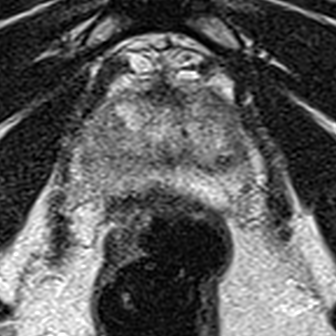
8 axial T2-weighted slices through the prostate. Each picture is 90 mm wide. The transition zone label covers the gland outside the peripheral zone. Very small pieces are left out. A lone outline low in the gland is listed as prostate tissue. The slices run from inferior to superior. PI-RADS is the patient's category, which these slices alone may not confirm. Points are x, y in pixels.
Picture 1, apex. Transition zone (TZ): (197, 130).
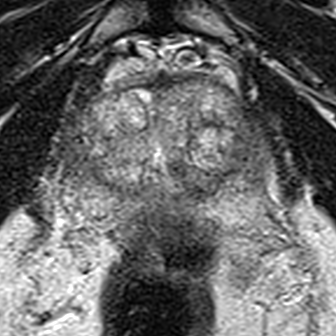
Picture 2, mid-gland. The transition zone (TZ) is at (176, 137).
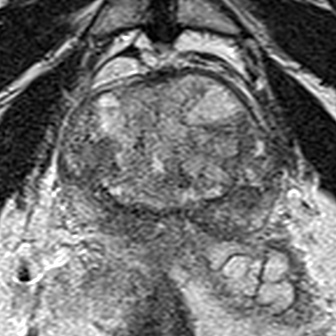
Picture 3, mid-gland. Transition zone (TZ): (175, 144).
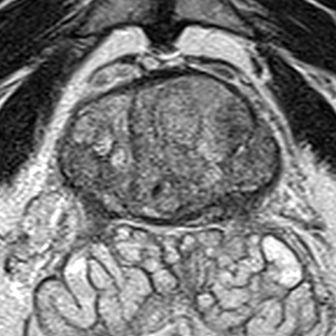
Picture 4. The transition zone (TZ) is at (184, 149).
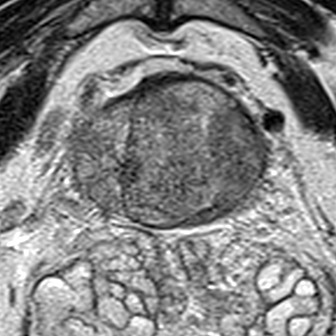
Picture 5. Transition zone (TZ): (177, 153).
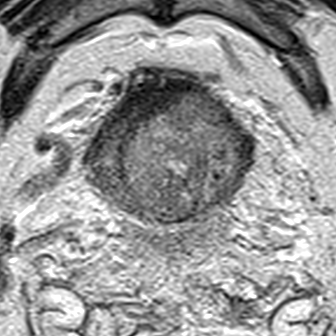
Picture 6. Transition zone (TZ): (167, 157).
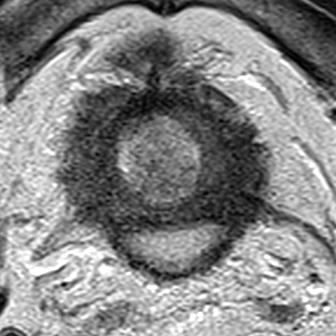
Picture 7, base. Transition zone (TZ): (159, 160).
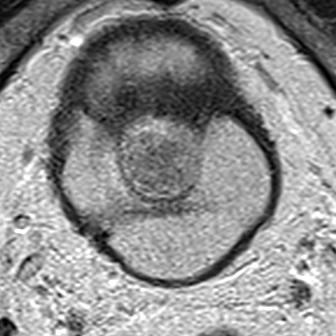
Picture 8, base. Position of the transition zone (TZ): (160, 160).
- Largest cross-section: about 59 x 40 mm (transverse x anteroposterior).
- The transition zone accounts for about 90% of the outlined gland volume.
- About 10% of the outlined gland is peripheral zone.
- Assessment category: PI-RADS 2 (clinically significant cancer unlikely).